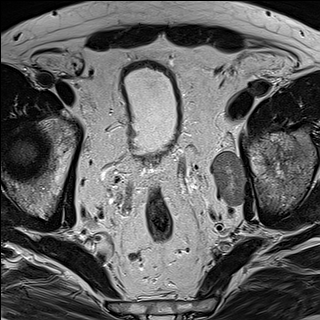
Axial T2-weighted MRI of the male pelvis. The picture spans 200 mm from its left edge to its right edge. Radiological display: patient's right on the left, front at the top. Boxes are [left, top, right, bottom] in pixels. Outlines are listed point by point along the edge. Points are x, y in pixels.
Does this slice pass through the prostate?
The prostate is not on this slice. The slice is superior to the prostate base.